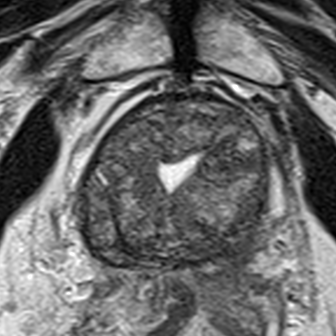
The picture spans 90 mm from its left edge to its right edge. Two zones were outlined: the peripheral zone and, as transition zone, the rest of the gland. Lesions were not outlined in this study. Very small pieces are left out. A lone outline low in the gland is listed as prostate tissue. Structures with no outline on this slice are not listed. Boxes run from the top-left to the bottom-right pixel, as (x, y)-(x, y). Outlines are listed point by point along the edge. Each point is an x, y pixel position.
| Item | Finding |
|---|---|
| Study | T2-weighted prostate MRI, transverse slice |
| Level | mid-gland |
| Peripheral zone | outline (269, 166) (275, 169) (282, 185) (282, 212) (273, 228) (241, 255) (207, 264) (151, 269) (113, 257) (96, 243) (91, 233) (89, 185) (95, 174) (114, 225) (121, 239) (132, 250) (146, 257) (171, 262) (205, 255) (229, 243) (254, 218) (264, 197) |
| Transition zone | box (96, 98)-(266, 262) |
| Gland size | 52 x 46 mm (transverse x anteroposterior) |
| Transition zone share | about 85% of the gland's area |